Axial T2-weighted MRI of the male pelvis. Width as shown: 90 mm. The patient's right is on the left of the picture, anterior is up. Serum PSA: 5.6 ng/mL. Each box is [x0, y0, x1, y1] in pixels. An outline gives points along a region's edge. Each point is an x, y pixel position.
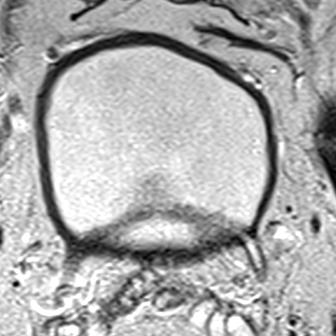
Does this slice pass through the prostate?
No. The slice is superior to the prostate base.